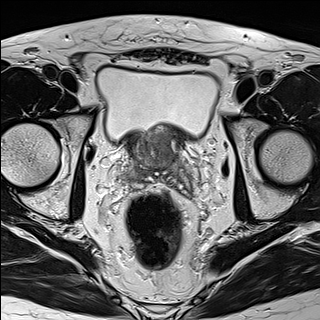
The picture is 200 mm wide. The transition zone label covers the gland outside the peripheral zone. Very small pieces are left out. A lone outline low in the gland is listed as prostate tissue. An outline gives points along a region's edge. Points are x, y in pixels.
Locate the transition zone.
Outline 158,125 176,135 177,157 163,170 149,170 138,162 132,142 137,136 146,134.
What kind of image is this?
Axial T2-weighted MRI of the prostate.
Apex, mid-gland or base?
Base.